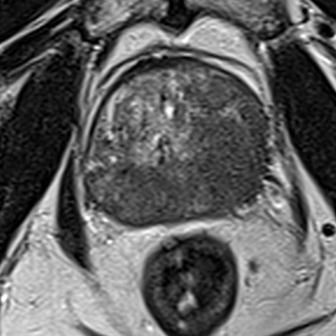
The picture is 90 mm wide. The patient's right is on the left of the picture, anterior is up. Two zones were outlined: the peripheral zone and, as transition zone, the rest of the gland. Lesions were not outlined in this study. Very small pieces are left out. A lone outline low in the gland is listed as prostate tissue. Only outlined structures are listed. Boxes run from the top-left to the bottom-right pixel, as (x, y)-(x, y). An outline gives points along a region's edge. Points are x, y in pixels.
{"study": "T2-weighted prostate MRI, transverse slice", "level": "mid-gland", "peripheral zone (PZ)": "outline (257, 109) (267, 138) (263, 172) (256, 188) (228, 208) (173, 224) (138, 224) (107, 212) (87, 183) (110, 168) (162, 166) (198, 154) (230, 124)", "transition zone": "box (86, 61)-(258, 179)", "gland size": "49 x 44 mm (transverse x anteroposterior)", "transition zone share": "about 55% of the gland's area"}